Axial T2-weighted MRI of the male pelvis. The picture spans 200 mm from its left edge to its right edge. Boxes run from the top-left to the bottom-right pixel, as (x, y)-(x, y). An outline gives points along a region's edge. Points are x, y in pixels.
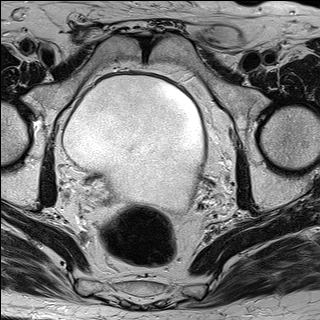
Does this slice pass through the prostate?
The prostate is not on this slice. The slice is superior to the prostate base.